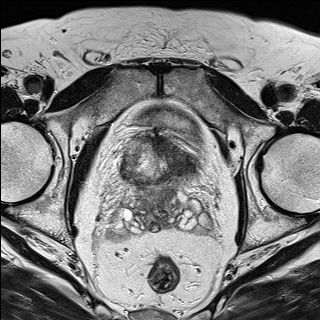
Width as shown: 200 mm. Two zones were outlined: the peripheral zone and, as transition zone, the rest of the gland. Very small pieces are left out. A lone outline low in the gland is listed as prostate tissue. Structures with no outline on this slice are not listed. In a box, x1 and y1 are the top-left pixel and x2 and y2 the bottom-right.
{"study": "Axial T2-weighted MRI of the prostate", "level": "base", "transition zone (TZ)": "box x1=123 y1=134 x2=179 y2=182"}